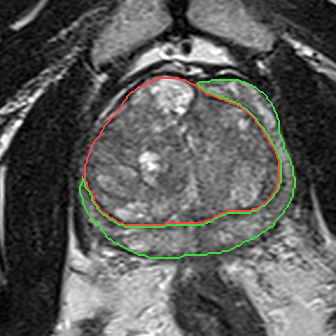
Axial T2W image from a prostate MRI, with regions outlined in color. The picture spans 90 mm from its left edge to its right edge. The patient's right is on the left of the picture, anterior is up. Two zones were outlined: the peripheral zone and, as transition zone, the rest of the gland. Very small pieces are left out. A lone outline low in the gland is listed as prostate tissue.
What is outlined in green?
The peripheral zone.
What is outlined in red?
The transition zone (TZ).